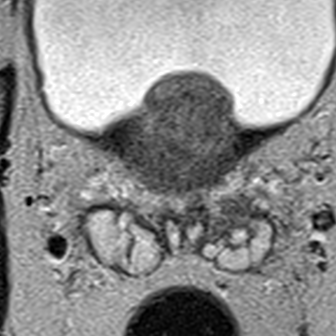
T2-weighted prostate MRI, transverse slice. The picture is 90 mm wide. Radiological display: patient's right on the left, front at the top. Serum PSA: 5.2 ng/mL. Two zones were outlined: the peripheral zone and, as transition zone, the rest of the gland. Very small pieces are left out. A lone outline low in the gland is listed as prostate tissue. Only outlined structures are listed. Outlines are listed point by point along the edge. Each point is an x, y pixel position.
- The slice passes through the prostate at the base.
- The transition zone is at outline 174,72 204,72 231,97 235,150 200,186 145,176 128,149 152,86.